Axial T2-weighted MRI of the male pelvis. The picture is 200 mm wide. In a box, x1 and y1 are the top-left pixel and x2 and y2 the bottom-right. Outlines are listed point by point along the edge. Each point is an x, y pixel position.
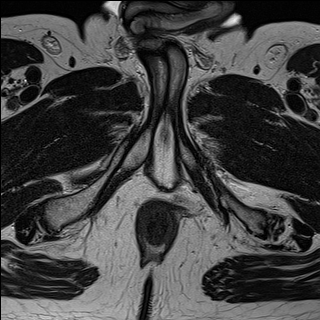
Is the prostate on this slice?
This slice does not pass through the prostate. The slice lies below the apex of the gland.